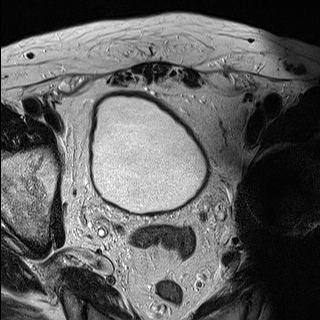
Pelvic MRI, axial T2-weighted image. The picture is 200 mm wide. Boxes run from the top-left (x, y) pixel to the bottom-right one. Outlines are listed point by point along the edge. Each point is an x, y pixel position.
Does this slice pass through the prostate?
The prostate is not on this slice. The slice lies above the base of the gland.